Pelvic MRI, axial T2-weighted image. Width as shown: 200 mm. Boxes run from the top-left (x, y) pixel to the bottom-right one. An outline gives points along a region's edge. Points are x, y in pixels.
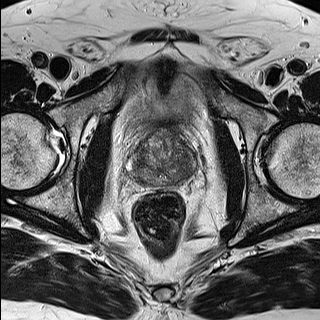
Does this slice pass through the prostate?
Yes.
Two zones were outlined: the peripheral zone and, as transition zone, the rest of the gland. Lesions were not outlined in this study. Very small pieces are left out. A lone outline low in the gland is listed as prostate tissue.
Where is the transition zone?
Outline 158,127 178,132 193,150 197,166 192,175 180,183 144,186 130,176 127,160 144,138.